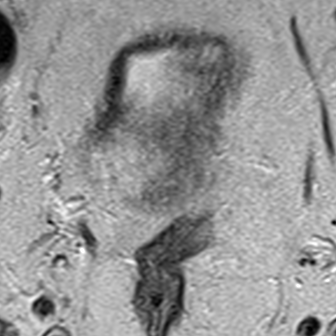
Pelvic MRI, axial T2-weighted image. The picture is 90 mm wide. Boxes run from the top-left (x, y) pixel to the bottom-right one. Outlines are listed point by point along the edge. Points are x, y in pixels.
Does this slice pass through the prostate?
The prostate is not on this slice. The slice lies above the base of the gland.